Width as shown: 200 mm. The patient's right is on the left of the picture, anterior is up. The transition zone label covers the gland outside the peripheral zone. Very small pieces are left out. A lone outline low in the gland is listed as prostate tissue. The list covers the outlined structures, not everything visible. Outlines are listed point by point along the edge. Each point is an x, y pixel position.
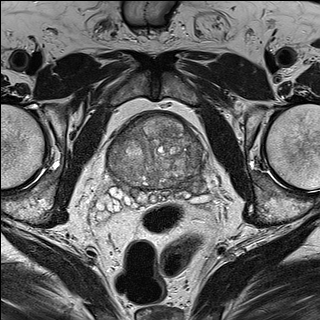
T2-weighted prostate MRI, transverse slice. The transition zone (TZ) is at outline 151,110 183,117 198,132 206,148 205,164 194,178 162,191 124,186 113,177 106,164 108,146 119,131.